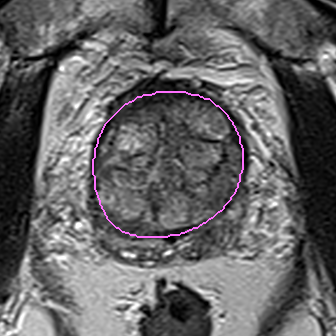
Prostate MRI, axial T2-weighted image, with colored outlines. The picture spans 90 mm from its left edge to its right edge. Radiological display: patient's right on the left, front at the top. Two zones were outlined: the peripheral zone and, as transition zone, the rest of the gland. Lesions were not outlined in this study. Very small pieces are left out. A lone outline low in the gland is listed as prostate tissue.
- Outlined in magenta: the transition zone (TZ).